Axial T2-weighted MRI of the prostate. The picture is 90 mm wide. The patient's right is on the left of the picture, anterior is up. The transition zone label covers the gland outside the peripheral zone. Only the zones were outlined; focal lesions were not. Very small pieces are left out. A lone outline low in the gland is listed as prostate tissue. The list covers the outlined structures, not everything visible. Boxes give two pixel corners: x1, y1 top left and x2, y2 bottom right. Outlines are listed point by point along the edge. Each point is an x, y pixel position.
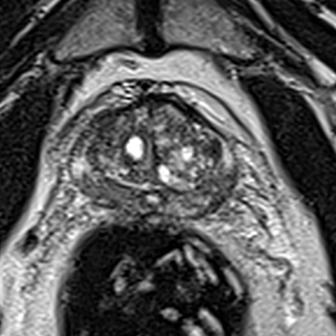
- The slice passes through the prostate at the mid-gland.
- Position of the peripheral zone (PZ): outline 93,123 96,126 89,137 89,160 109,181 144,195 183,193 201,184 218,168 225,150 223,140 234,154 232,186 216,205 196,212 125,207 106,202 90,193 71,167 73,147 80,133.
- Transition zone: box x1=89 y1=102 x2=225 y2=195.
- On this slice the prostate is 44 mm wide and 29 mm front to back.